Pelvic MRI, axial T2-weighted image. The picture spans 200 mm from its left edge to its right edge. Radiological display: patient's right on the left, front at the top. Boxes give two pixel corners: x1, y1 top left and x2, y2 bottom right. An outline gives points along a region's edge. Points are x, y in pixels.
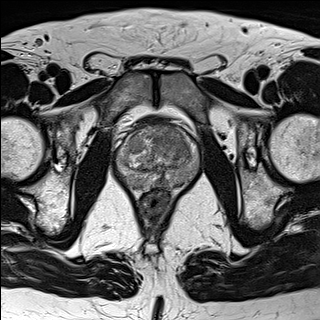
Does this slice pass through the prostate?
Yes.
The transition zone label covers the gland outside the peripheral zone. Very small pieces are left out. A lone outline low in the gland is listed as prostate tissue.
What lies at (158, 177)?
The peripheral zone.
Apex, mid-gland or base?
Mid-gland.
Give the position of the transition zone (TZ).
(155, 146).